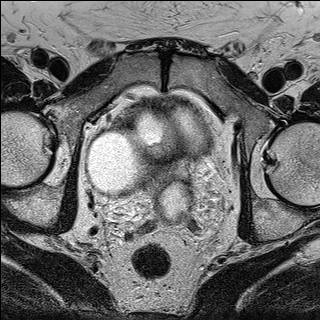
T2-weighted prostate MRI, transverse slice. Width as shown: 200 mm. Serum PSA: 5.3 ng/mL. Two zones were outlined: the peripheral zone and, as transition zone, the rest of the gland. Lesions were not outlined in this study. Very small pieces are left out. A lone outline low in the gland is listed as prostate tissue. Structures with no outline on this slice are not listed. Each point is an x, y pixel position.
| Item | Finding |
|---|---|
| Level | base |
| Transition zone (TZ) | (163, 147) |